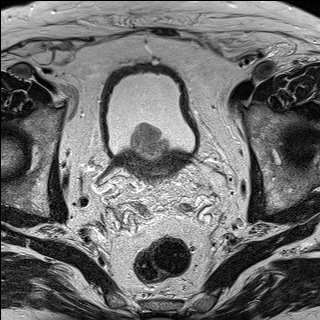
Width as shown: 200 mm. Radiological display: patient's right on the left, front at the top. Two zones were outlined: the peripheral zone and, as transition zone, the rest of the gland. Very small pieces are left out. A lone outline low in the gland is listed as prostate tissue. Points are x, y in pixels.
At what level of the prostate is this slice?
Base.
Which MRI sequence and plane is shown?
Axial T2W image from a prostate MRI.
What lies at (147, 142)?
The transition zone.